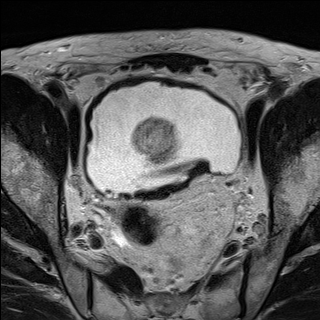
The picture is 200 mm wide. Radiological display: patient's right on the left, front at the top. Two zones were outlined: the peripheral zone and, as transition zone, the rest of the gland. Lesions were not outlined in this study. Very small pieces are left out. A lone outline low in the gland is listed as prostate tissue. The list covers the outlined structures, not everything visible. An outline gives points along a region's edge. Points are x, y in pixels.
Axial T2W image from a prostate MRI. This slice is at the base. Transition zone: outline 149,116 164,121 173,133 172,144 156,156 142,154 131,140 135,126.